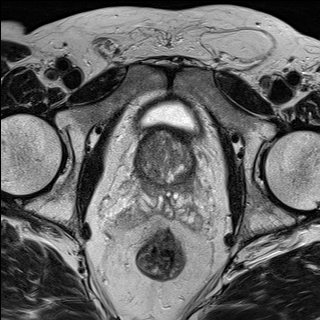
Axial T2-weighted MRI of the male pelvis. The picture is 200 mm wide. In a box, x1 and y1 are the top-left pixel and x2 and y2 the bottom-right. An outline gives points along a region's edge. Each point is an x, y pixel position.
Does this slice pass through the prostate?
Yes.
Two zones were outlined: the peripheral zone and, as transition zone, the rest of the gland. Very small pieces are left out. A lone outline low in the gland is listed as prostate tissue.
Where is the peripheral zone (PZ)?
Outline 194,168 192,185 189,189 185,190 174,189 163,194 152,195 145,192 139,179 139,176 144,177 152,183 163,186 174,185 183,180.
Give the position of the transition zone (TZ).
Outline 157,126 180,135 195,156 195,168 175,186 151,184 136,172 138,146 148,132.